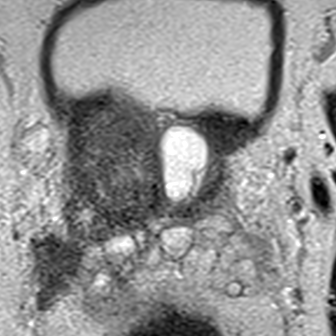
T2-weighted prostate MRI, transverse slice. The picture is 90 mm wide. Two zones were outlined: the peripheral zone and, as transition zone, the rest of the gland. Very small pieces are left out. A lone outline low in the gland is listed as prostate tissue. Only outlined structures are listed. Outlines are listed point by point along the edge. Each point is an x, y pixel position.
This slice is at the base. Position of the transition zone: outline (109, 99) (198, 121) (222, 162) (209, 198) (161, 222) (103, 209) (82, 182) (71, 141) (80, 116).